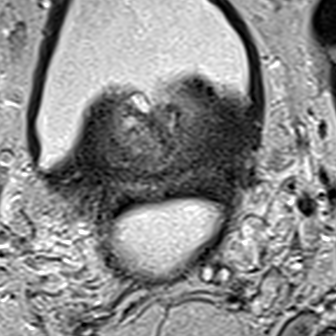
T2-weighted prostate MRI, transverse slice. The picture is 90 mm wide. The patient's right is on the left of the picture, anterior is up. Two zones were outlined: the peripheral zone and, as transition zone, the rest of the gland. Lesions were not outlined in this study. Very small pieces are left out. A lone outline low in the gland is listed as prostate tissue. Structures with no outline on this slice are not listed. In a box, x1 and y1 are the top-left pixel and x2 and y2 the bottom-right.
The slice passes through the prostate at the base. Transition zone (TZ): box x1=109 y1=87 x2=205 y2=171.